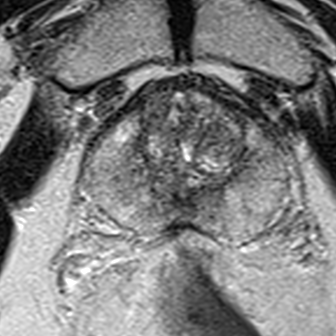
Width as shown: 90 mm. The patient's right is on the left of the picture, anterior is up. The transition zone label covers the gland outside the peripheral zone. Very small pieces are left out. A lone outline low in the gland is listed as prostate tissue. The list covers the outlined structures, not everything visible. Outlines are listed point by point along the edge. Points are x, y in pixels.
Findings: Prostate MRI, axial T2-weighted image. Position of the peripheral zone: outline 145,102 137,131 139,153 155,176 179,188 213,185 242,158 244,126 226,104 248,113 270,135 284,158 284,201 262,235 219,241 191,225 131,232 100,211 92,196 93,153 102,137. Transition zone (TZ): outline 168,90 207,92 244,120 246,154 219,185 178,190 142,165 137,119. The gland measures 51 mm transverse by 40 mm anteroposterior on this slice. About 35% of the gland's area here is transition zone.